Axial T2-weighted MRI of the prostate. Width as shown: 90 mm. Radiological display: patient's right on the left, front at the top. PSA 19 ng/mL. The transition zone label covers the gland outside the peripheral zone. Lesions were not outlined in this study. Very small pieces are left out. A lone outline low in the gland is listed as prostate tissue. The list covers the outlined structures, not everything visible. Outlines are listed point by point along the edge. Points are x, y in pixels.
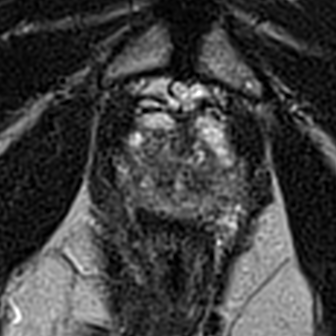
- This slice is at the apex.
- Position of the peripheral zone (PZ): outline 151,111 166,111 172,116 170,133 150,148 147,167 150,176 163,189 175,193 192,189 211,170 211,159 194,136 194,118 213,117 229,127 238,150 240,180 237,189 213,213 204,216 151,213 142,210 121,189 115,174 118,147 130,123.
- The transition zone (TZ) is at outline 172,116 194,116 195,135 212,158 208,177 181,194 162,189 146,168 149,147 169,132.
- On this slice the prostate is 34 mm wide and 28 mm front to back.